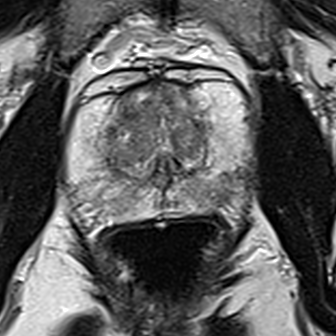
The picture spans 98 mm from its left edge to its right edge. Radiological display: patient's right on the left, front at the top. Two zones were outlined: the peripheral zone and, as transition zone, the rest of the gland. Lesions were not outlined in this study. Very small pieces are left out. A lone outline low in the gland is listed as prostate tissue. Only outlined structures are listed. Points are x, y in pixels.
- Axial T2W image from a prostate MRI.
- Peripheral zone (PZ): (223, 108).
- The transition zone (TZ) is at (154, 132).
- About 40% of the gland's area here is transition zone.
- The peripheral zone is hyperintense to the transition zone.